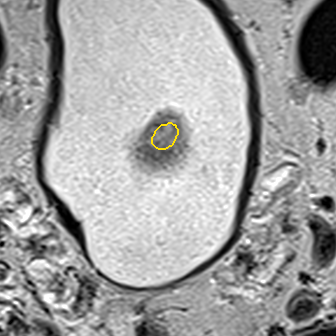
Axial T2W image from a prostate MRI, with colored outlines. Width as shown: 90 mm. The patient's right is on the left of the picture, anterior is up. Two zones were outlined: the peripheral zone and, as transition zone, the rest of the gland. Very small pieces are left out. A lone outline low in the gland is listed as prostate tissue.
{"yellow": "transition zone"}